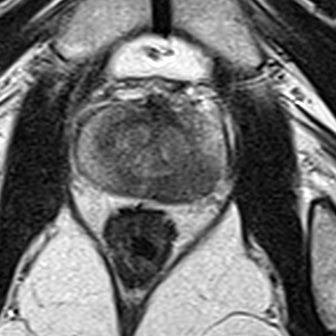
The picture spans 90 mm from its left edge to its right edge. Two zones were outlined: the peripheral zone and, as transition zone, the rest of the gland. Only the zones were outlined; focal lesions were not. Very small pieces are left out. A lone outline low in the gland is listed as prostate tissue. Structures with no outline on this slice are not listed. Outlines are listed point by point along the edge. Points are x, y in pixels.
Axial T2-weighted MRI of the prostate. Position of the peripheral zone (PZ): outline 128,101 187,110 216,132 223,167 211,191 158,203 102,189 79,168 79,128 99,108, leaving out outline 134,117 168,117 188,129 191,159 179,177 137,184 103,160 103,131. The transition zone is at outline 134,117 168,117 188,129 191,159 179,177 137,184 103,160 103,131. On this slice the prostate is 39 mm wide and 28 mm front to back.